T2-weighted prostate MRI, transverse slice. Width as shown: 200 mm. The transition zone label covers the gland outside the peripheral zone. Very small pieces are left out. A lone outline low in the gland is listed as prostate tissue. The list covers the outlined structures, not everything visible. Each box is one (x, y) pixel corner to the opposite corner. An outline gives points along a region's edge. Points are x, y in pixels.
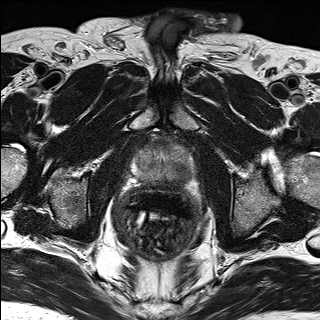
- The peripheral zone is at outline 188,154 191,160 191,172 188,178 180,183 154,184 151,182 142,181 136,178 131,170 131,162 134,158 136,166 143,171 148,171 158,165 179,169 186,164 188,160.
- Position of the transition zone: box (134, 141) to (188, 171).
- The gland measures 38 mm transverse by 27 mm anteroposterior on this slice.
- The transition zone makes up about 60% of the gland's cross-section.